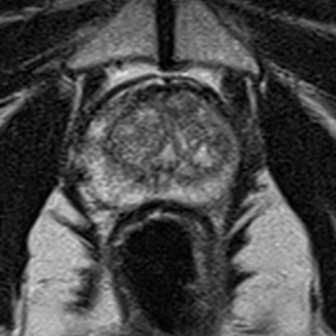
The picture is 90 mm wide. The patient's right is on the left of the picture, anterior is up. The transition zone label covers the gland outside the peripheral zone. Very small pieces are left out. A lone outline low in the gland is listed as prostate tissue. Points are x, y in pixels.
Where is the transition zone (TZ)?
(167, 139).
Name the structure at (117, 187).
The peripheral zone.
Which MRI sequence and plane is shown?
Axial T2W image from a prostate MRI.